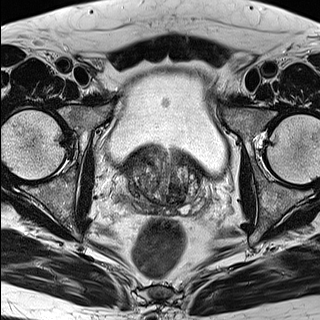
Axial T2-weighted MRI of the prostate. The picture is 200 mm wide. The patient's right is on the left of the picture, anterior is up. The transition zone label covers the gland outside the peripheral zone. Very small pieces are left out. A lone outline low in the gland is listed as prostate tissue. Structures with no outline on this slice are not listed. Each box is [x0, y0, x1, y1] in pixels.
This slice is at the base. Transition zone (TZ): box [133, 153, 196, 204].